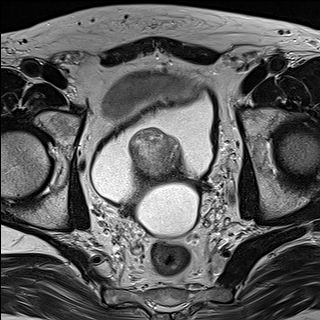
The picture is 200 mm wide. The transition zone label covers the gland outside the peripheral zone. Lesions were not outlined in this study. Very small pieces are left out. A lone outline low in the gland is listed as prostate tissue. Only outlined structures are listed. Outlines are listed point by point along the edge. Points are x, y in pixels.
{"study": "T2-weighted prostate MRI, transverse slice", "level": "base", "transition zone": "outline (146, 128) (161, 130) (179, 145) (179, 162) (162, 177) (144, 175) (129, 151) (131, 138)"}